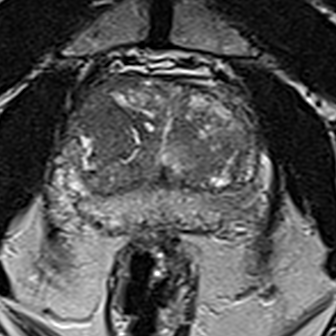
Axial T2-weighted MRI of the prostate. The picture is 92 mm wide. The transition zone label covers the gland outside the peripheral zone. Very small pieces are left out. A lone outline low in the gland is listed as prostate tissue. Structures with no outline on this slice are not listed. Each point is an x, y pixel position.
{"peripheral zone": "(147, 205)", "transition zone": "(135, 128)", "gland size": "52 x 43 mm (transverse x anteroposterior)", "transition zone share": "about 70% of the gland's area"}